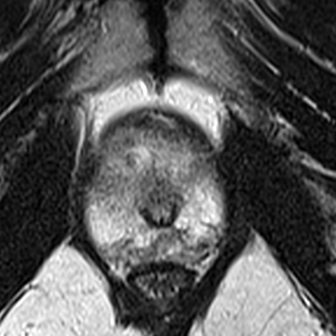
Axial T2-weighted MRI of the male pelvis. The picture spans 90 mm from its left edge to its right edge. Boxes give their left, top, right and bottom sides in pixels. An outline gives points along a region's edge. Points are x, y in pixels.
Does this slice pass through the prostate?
Yes.
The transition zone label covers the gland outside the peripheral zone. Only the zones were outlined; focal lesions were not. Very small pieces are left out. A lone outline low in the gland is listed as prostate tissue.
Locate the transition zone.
(151, 162).
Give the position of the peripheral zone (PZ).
(118, 230).